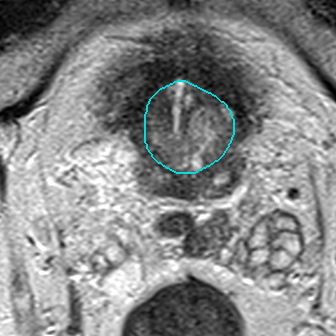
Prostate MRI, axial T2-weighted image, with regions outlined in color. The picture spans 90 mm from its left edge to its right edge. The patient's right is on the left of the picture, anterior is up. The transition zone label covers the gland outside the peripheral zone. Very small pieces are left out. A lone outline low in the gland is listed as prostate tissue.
Cyan: the transition zone.
This slice is at the base.